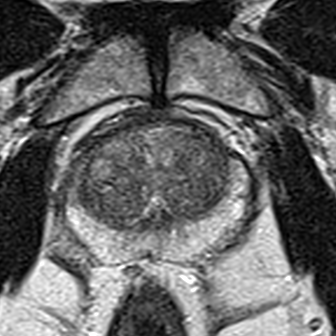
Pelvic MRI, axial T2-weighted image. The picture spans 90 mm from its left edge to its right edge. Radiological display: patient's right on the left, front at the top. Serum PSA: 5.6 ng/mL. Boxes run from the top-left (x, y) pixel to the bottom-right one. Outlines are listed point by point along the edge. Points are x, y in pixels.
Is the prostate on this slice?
Yes.
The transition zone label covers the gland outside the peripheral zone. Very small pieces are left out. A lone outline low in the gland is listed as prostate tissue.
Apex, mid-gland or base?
Mid-gland.
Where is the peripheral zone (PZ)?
(186, 240).
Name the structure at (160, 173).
The transition zone.